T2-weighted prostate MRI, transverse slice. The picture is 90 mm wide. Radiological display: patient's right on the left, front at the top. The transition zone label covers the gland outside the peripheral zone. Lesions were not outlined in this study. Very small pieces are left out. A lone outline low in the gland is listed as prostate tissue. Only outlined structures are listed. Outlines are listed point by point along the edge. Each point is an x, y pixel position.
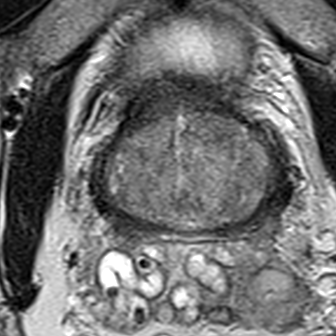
The slice passes through the prostate at the base. The transition zone is at outline (194, 114) (232, 119) (257, 136) (268, 157) (257, 206) (195, 228) (118, 208) (105, 187) (113, 150) (147, 124).